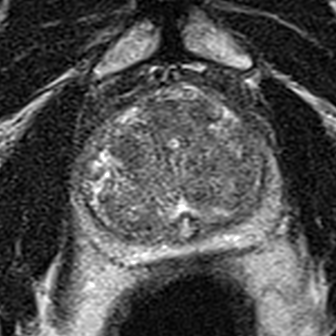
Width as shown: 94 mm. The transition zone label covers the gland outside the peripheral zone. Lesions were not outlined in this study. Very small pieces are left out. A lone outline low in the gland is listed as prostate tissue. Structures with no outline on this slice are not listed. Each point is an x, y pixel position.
{"study": "T2-weighted prostate MRI, transverse slice", "peripheral zone": "(247, 232)", "transition zone (TZ)": "(171, 166)", "transition zone share": "about 75% of the gland's area", "peripheral zone signal": "hyperintense to the transition zone"}